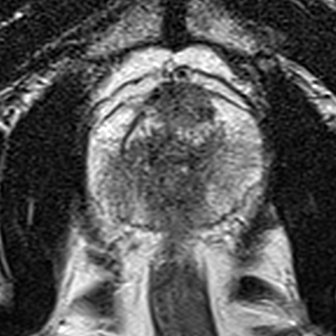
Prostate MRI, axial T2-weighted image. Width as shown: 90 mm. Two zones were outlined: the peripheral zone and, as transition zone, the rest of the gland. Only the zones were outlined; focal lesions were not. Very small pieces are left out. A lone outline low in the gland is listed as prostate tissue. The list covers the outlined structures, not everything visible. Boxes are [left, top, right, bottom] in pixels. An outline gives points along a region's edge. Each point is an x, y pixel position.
The slice passes through the prostate at the mid-gland. Peripheral zone (PZ): outline 201,90 251,113 263,130 265,173 254,196 193,230 151,230 100,206 86,183 93,130 105,113 148,94 128,133 128,161 135,175 166,195 185,195 209,177 221,135 216,112. Position of the transition zone (TZ): box [128, 85, 221, 195]. The peripheral zone has higher T2 signal than the transition zone.